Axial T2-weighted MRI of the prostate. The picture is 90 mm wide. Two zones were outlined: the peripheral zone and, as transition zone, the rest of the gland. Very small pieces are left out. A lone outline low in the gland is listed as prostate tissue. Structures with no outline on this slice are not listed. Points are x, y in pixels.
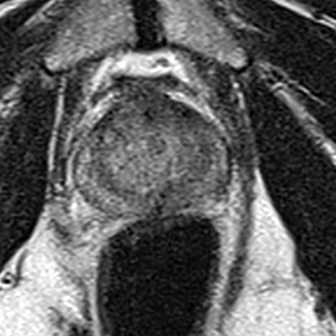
Findings: Level: mid-gland. Peripheral zone: (205, 188). Position of the transition zone (TZ): (150, 143). About 60% of the gland's area here is transition zone.